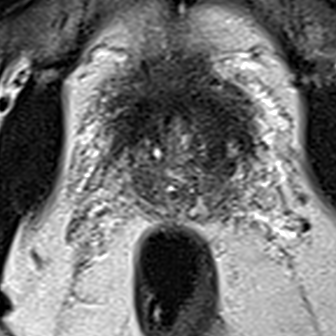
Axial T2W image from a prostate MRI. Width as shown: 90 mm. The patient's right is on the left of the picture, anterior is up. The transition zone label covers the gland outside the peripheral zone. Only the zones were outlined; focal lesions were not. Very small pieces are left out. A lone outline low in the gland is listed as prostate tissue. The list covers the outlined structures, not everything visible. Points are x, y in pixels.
Level: base. The transition zone is at (181, 156).